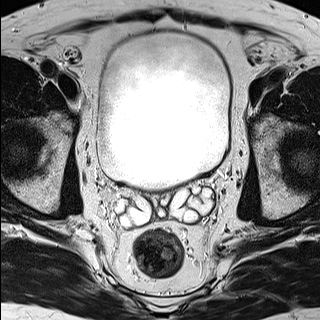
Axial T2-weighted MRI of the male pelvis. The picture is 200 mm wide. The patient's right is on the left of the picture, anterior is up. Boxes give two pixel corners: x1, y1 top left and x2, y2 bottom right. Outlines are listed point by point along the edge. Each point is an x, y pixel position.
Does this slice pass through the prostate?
The prostate is not on this slice. The slice lies above the base of the gland.